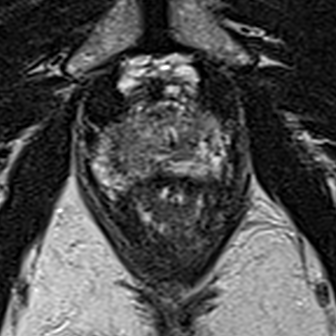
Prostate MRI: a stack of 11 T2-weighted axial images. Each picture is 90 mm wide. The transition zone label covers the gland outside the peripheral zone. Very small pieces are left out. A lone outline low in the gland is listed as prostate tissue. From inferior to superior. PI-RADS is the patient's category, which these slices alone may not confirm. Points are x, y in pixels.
Picture 1, apex. Position of the outlined prostate tissue: (161, 134).
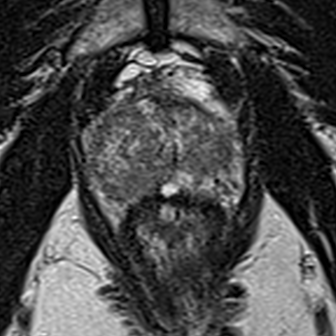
Picture 2, apex. Position of the outlined prostate tissue: (147, 140).
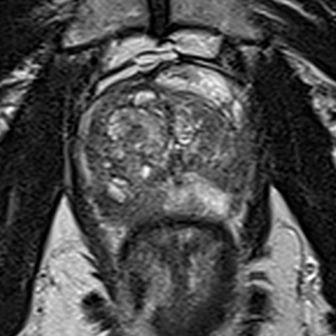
Picture 3, apex. Position of the outlined prostate tissue: (148, 154).
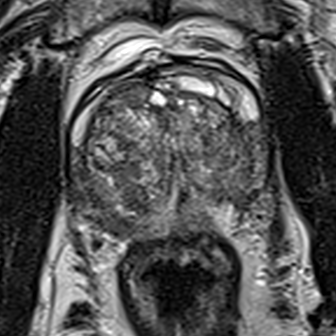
Picture 4. The transition zone is at (154, 157).
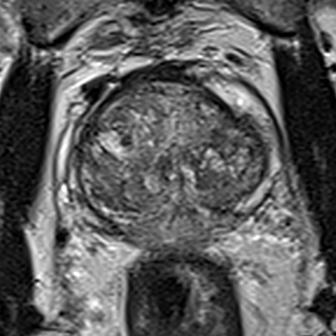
Picture 5, mid-gland. Transition zone: (165, 155).
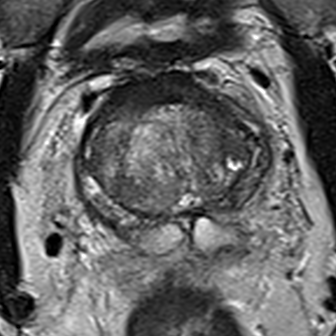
Picture 6, mid-gland. Transition zone: (164, 152).
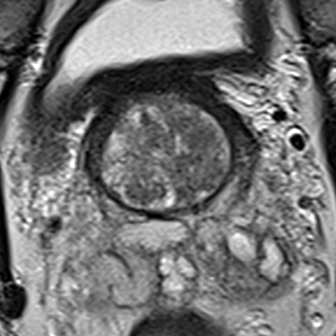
Picture 7. Position of the transition zone: (162, 151).
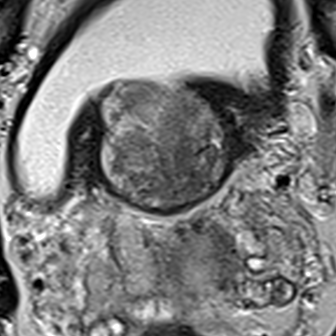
Picture 8. The transition zone is at (160, 148).
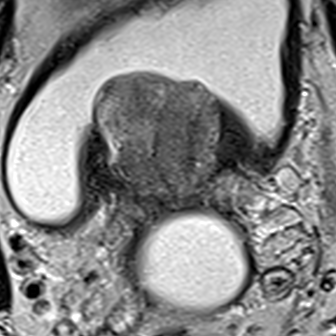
Picture 9, base. The transition zone is at (160, 137).
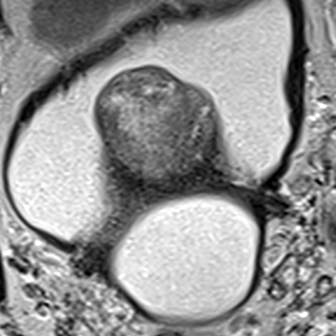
Picture 10, base. Position of the transition zone: (157, 127).
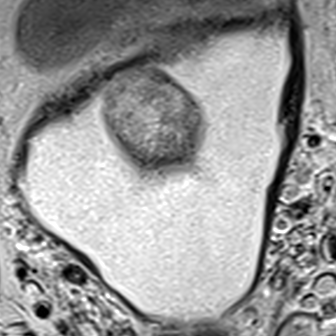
Picture 11, base. Transition zone: (151, 117).
At its widest (picture 5) the gland measures 51 mm transverse by 45 mm anteroposterior. Assessment category: PI-RADS 3 (equivocal for clinically significant cancer).